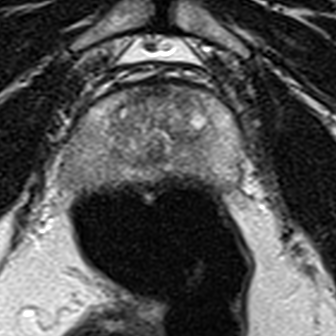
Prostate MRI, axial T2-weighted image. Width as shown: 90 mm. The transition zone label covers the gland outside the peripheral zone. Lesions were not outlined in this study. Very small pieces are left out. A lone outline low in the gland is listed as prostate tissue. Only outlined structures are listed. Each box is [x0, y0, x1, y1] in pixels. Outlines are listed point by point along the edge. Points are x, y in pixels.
Position of the peripheral zone (PZ): outline 140,85 145,88 112,122 110,143 118,154 140,164 155,164 189,149 205,131 205,117 174,86 192,87 232,108 243,137 241,182 206,185 190,176 174,175 153,183 70,190 62,180 62,166 83,112 112,92. Position of the transition zone: box [110, 85, 205, 164]. The gland measures 49 mm transverse by 29 mm anteroposterior on this slice.